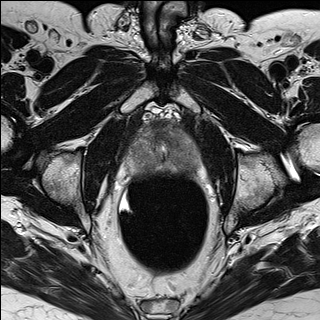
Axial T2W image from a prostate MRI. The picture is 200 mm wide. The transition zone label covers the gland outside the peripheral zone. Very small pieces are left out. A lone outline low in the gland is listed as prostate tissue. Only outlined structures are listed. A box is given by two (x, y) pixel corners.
Level: apex. Position of the outlined prostate tissue: box (129, 119)-(200, 175).